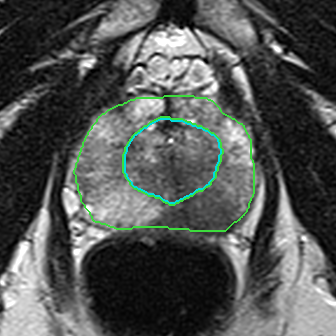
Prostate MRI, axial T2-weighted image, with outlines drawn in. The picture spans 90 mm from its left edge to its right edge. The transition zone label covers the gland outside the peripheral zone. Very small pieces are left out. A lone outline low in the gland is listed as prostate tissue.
{"green": "peripheral zone (PZ)", "cyan": "transition zone"}